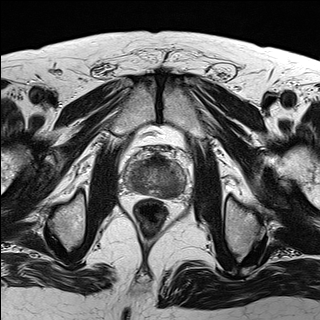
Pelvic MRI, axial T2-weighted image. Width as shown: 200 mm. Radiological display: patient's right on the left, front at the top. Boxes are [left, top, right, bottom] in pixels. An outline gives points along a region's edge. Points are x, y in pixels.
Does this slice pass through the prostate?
Yes.
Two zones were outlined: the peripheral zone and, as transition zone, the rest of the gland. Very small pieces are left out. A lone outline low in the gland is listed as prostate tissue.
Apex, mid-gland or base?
Base.
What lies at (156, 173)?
The transition zone.
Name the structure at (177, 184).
The peripheral zone (PZ).